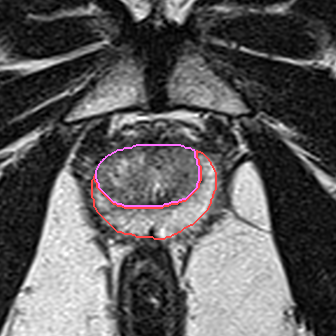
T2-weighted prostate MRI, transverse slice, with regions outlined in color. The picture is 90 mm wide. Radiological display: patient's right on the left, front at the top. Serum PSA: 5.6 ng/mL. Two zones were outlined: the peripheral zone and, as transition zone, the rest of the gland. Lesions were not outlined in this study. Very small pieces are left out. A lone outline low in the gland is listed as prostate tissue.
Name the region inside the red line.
The peripheral zone.
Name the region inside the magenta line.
The transition zone.
Level: apex. The peripheral zone has higher T2 signal than the transition zone.